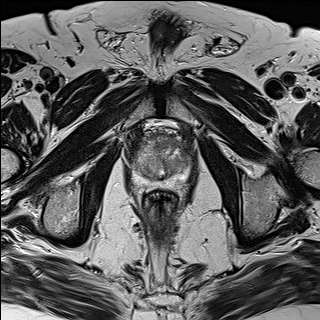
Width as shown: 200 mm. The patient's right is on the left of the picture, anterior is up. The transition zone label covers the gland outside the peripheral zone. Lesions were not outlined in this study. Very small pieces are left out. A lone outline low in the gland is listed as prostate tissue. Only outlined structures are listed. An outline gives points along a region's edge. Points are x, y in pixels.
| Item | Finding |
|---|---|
| Study | T2-weighted prostate MRI, transverse slice |
| Level | apex |
| Peripheral zone (PZ) | outline 192,163 193,169 189,179 181,185 154,185 140,188 133,183 133,168 152,179 162,180 171,177 179,171 184,170 |
| Transition zone | outline 159,133 180,139 193,163 168,180 155,181 138,172 132,165 142,143 |
| Peripheral zone signal | hyperintense to the transition zone |